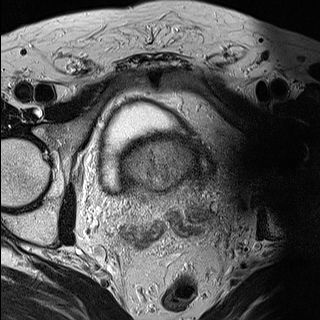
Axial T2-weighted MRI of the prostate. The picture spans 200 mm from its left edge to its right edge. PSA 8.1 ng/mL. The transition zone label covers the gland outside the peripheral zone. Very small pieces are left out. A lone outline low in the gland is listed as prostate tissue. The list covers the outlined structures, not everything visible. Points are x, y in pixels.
Findings: Level: base. Transition zone (TZ): (154, 164).